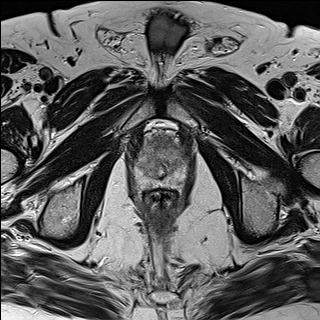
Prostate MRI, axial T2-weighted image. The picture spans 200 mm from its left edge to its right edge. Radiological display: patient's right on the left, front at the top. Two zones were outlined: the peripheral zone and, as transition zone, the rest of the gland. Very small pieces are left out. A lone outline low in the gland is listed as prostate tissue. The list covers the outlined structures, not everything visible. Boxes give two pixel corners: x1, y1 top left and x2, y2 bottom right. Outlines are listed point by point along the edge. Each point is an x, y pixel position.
- This slice is at the apex.
- The peripheral zone is at outline 181,160 186,160 188,177 184,185 181,187 164,187 145,190 136,183 134,174 135,166 149,177 154,179 161,179 165,177.
- The transition zone is at box x1=135 y1=137 x2=186 y2=179.
- The peripheral zone has higher T2 signal than the transition zone.